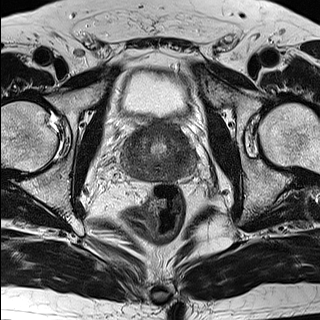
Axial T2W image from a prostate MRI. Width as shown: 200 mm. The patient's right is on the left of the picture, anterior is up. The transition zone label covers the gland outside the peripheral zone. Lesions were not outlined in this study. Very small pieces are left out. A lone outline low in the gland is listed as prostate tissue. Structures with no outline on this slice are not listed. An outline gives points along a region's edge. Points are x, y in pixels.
- Position of the peripheral zone (PZ): outline 130,140 129,145 135,158 141,164 153,170 174,170 180,168 186,163 194,148 196,154 195,166 189,173 175,178 146,178 137,175 129,171 123,164 123,150.
- Transition zone: outline 157,119 178,127 193,145 186,164 179,170 152,171 135,159 128,146 135,130.
- On this slice the prostate is 46 mm wide and 36 mm front to back.
- About 75% of the gland's area here is transition zone.